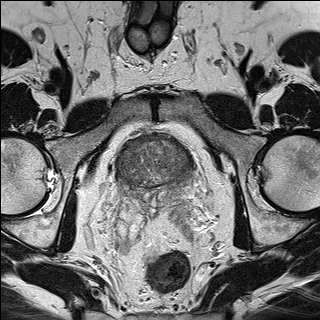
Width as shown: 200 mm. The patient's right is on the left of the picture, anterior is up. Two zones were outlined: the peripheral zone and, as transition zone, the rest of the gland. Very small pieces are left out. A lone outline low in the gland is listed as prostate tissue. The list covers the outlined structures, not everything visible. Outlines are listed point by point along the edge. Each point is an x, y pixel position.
- Prostate MRI, axial T2-weighted image.
- Position of the transition zone: outline (153, 135) (175, 140) (188, 153) (187, 175) (162, 189) (125, 185) (116, 171) (120, 153) (132, 141).